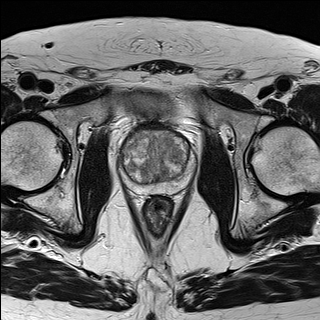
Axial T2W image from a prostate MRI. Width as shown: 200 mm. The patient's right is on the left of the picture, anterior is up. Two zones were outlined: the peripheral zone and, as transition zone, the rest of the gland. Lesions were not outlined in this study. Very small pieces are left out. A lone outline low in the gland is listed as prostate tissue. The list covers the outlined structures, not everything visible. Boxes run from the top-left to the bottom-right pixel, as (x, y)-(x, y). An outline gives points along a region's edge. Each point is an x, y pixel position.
The slice passes through the prostate at the mid-gland. Peripheral zone: outline (190, 148) (197, 162) (196, 173) (191, 184) (180, 193) (165, 196) (139, 195) (124, 184) (119, 173) (119, 162) (128, 176) (137, 183) (152, 184) (171, 180) (179, 175) (186, 166) (190, 156). The transition zone (TZ) is at box (119, 126)-(190, 184). The gland measures 49 mm transverse by 44 mm anteroposterior on this slice. The peripheral zone is hyperintense to the transition zone.